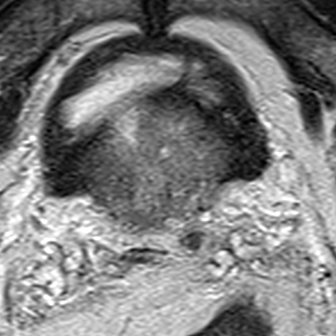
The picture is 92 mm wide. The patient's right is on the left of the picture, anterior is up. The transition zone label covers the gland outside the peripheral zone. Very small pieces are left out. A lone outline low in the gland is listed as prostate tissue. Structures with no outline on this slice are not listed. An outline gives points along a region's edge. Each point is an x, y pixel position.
Prostate MRI, axial T2-weighted image. The slice passes through the prostate at the base. The transition zone is at outline (153, 100) (201, 112) (229, 155) (216, 207) (173, 230) (144, 230) (115, 215) (86, 168) (91, 138).